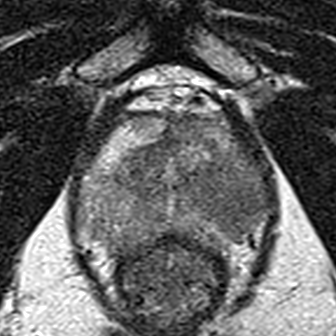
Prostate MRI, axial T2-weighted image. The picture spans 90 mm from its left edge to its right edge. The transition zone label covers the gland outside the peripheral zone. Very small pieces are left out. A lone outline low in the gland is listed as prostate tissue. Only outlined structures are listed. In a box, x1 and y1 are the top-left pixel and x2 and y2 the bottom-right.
{"peripheral zone (PZ)": "box x1=79 y1=118 x2=266 y2=255", "transition zone": "box x1=114 y1=139 x2=225 y2=206", "gland size": "50 x 37 mm (transverse x anteroposterior)", "transition zone share": "about 25% of the gland's area"}